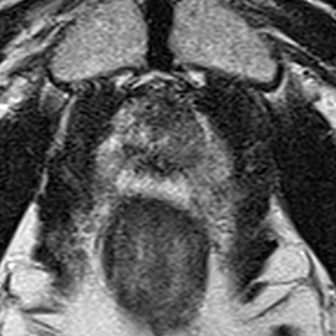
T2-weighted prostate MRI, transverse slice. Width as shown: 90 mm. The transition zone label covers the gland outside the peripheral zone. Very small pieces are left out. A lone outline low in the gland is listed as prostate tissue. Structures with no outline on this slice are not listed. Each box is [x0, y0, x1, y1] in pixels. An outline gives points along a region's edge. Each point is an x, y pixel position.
This slice is at the apex. Position of the peripheral zone: outline 143,98 165,103 145,109 133,121 126,140 129,148 149,165 179,168 188,165 201,149 196,120 176,105 203,112 217,126 224,142 224,165 205,193 182,203 157,203 129,191 115,179 108,163 110,129 127,105. Position of the transition zone: box [126, 105, 201, 168]. On this slice the prostate is 31 mm wide and 28 mm front to back. The transition zone makes up about 40% of the gland's cross-section. The peripheral zone is hyperintense to the transition zone.